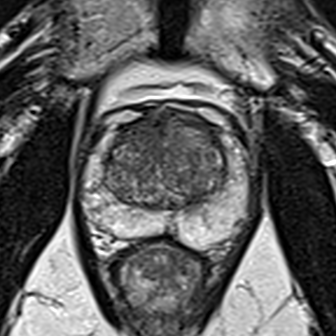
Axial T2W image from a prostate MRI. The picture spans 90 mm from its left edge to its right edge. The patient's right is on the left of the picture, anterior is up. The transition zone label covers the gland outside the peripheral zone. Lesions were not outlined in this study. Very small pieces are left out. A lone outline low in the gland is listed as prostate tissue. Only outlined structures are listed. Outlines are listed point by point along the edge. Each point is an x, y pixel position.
This slice is at the mid-gland. Peripheral zone: outline (215, 129) (240, 150) (247, 178) (245, 215) (226, 241) (197, 248) (169, 234) (117, 236) (103, 229) (89, 213) (84, 196) (89, 164) (103, 141) (116, 132) (117, 142) (105, 164) (110, 191) (129, 204) (170, 211) (204, 199) (221, 182) (226, 156). Transition zone: outline (155, 113) (216, 129) (228, 171) (206, 200) (165, 213) (109, 193) (103, 163) (118, 131). The gland measures 44 mm transverse by 36 mm anteroposterior on this slice. The transition zone makes up about 55% of the gland's cross-section. The peripheral zone has higher T2 signal than the transition zone.